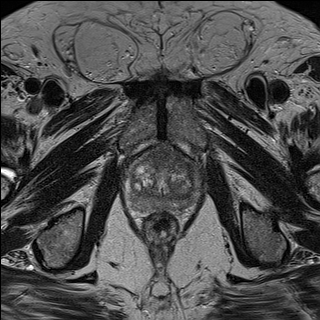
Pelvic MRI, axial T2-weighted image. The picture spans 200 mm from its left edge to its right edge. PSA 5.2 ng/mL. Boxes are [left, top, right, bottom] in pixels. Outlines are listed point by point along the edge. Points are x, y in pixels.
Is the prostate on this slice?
Yes.
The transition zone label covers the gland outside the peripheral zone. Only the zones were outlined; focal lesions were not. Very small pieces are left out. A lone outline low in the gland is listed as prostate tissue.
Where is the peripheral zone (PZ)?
Outline 147,148 151,148 135,167 133,171 131,184 133,192 138,197 144,199 166,198 179,201 187,198 193,191 194,179 191,168 185,157 194,163 199,174 199,188 196,199 192,205 184,209 167,208 160,211 151,212 140,212 129,205 123,193 123,179 128,167 135,157 141,151.
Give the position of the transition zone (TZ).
Outline 155,145 173,147 185,156 195,178 194,192 188,199 143,200 132,193 132,170.